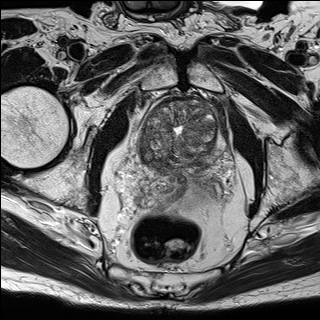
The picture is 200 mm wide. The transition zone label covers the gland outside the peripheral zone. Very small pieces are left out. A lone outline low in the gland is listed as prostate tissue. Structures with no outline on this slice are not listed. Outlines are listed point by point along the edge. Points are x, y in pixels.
Axial T2W image from a prostate MRI. Position of the peripheral zone (PZ): outline 145,128 146,138 155,157 162,164 172,168 184,167 203,157 211,149 216,140 217,128 223,137 223,148 218,157 205,168 188,172 162,172 155,169 142,154 141,135. The transition zone (TZ) is at outline 179,99 205,105 217,121 218,136 204,157 185,168 171,169 154,158 144,127 160,106.